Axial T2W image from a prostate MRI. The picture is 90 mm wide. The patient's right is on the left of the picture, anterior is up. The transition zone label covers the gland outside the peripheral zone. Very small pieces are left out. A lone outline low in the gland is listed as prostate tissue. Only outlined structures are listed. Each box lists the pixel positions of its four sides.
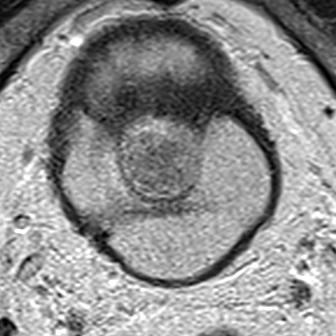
- Level: base.
- Transition zone (TZ): box left=122, top=120, right=199, bottom=202.